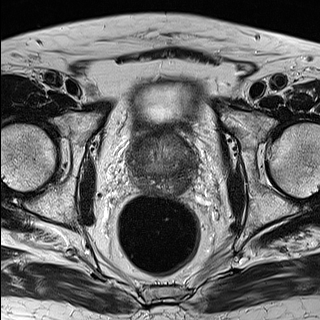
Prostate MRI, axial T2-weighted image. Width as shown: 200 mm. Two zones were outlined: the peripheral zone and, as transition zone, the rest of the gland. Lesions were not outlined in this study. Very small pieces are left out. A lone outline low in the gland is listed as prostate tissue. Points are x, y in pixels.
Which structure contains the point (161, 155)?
The transition zone (TZ).
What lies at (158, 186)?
The peripheral zone (PZ).